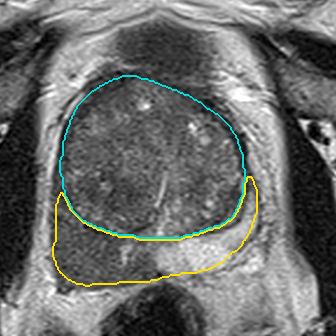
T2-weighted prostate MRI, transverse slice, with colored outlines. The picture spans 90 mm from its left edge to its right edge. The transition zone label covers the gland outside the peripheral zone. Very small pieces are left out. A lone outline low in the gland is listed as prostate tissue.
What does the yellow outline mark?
The peripheral zone (PZ).
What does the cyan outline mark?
The transition zone.
Level: mid-gland. On this slice the prostate is 55 mm wide and 57 mm front to back.